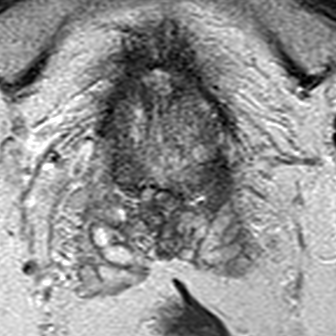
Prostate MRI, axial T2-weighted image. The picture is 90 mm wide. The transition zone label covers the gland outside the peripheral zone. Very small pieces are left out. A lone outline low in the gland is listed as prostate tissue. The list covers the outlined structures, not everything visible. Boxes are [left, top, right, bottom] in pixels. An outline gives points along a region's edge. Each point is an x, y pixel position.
Findings: The peripheral zone is at outline 136,82 192,86 221,105 229,154 213,180 164,191 119,169 101,117, with a gap at outline 177,92 209,104 217,146 197,173 155,181 126,155 115,117 136,97. The transition zone is at box [117, 93, 215, 179]. On this slice the prostate is 33 mm wide and 28 mm front to back. About 65% of the gland's area here is transition zone.